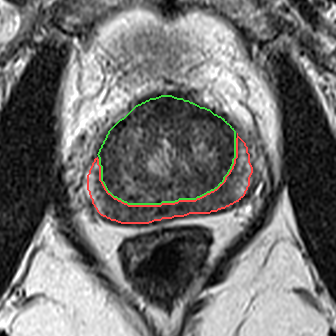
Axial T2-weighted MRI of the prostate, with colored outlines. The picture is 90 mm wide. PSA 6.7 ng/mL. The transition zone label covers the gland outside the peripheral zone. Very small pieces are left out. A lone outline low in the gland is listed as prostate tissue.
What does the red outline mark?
The peripheral zone (PZ).
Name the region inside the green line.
The transition zone (TZ).
On this slice the prostate is 44 mm wide and 34 mm front to back. About 75% of the gland's area here is transition zone.